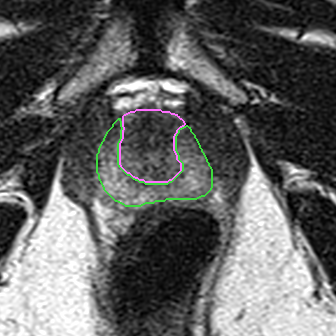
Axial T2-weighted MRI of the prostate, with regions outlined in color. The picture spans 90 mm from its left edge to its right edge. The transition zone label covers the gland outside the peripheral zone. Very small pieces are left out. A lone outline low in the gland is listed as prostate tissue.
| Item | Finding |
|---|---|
| Green | peripheral zone (PZ) |
| Magenta | transition zone (TZ) |
The gland measures 31 mm transverse by 26 mm anteroposterior on this slice. The transition zone makes up about 45% of the gland's cross-section. The peripheral zone is hyperintense to the transition zone.